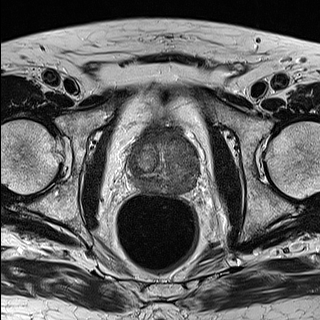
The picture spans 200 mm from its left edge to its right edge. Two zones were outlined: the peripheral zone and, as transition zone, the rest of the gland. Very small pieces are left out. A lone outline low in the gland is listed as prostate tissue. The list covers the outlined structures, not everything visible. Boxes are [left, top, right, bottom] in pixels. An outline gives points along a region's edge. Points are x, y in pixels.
Findings: Prostate MRI, axial T2-weighted image. The peripheral zone is at outline 130,160 133,173 137,177 146,180 174,181 187,176 199,165 199,174 197,181 191,188 173,194 158,194 142,190 129,180 127,175 127,162. The transition zone is at box [130, 133, 198, 181]. About 75% of the gland's area here is transition zone.